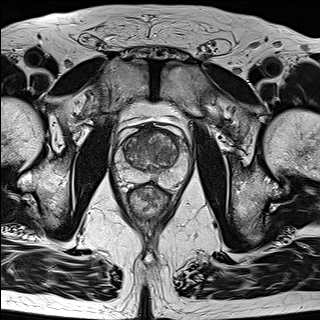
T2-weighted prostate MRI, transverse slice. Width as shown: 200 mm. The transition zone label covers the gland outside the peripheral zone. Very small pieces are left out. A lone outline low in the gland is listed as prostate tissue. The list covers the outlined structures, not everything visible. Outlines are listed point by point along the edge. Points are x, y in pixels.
{"level": "mid-gland", "peripheral zone": "outline 170,133 182,140 188,150 188,171 180,183 172,187 163,187 151,180 146,182 129,182 119,175 116,169 115,157 119,147 128,138 123,146 123,152 133,168 147,173 158,173 171,166 178,155 178,149", "transition zone": "outline 144,128 169,132 179,148 174,164 159,174 132,168 122,153 125,141", "gland size": "46 x 36 mm (transverse x anteroposterior)", "peripheral zone signal": "hyperintense to the transition zone"}